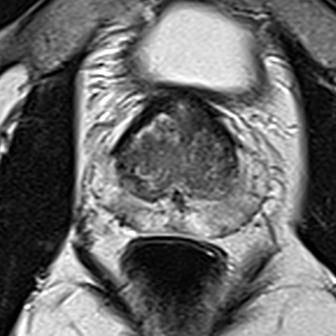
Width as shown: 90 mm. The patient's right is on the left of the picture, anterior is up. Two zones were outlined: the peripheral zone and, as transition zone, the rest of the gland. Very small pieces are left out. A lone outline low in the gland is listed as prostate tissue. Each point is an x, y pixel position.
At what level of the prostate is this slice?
Mid-gland.
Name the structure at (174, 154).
The transition zone (TZ).
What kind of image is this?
Prostate MRI, axial T2-weighted image.
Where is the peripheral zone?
(178, 212).